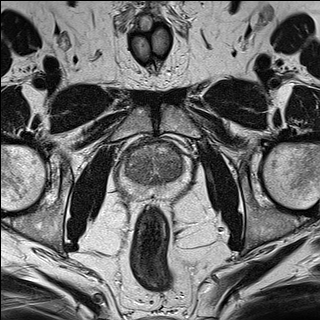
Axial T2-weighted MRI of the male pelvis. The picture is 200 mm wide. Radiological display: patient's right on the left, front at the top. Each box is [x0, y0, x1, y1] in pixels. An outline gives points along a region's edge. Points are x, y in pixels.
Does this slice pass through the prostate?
Yes.
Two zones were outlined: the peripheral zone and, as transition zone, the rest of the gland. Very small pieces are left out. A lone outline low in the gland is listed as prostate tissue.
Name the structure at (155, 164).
The transition zone.
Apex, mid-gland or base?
Mid-gland.
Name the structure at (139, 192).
The peripheral zone.